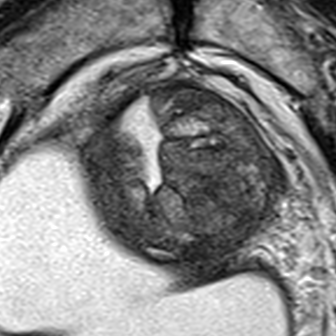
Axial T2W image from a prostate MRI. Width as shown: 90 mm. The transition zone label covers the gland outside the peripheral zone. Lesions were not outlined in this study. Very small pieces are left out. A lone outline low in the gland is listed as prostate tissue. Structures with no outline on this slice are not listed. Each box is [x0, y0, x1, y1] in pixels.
Findings: Transition zone (TZ): box [98, 96, 266, 257].